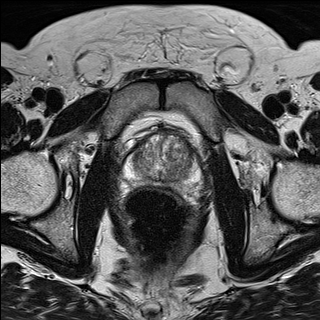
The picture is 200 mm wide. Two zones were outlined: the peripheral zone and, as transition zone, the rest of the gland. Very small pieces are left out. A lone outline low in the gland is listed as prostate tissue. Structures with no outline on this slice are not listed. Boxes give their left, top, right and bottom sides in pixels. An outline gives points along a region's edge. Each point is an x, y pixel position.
Findings: Prostate MRI, axial T2-weighted image. Peripheral zone (PZ): outline (136, 151) (140, 151) (135, 159) (135, 164) (137, 168) (147, 177) (162, 182) (176, 180) (182, 177) (188, 171) (191, 164) (190, 151) (195, 155) (198, 165) (200, 167) (201, 170) (200, 178) (196, 182) (184, 186) (166, 186) (154, 184) (142, 186) (134, 185) (125, 176) (124, 164) (126, 159) (133, 152). Transition zone (TZ): box left=135, top=134, right=191, bottom=182. On this slice the prostate is 48 mm wide and 33 mm front to back. The peripheral zone has higher T2 signal than the transition zone.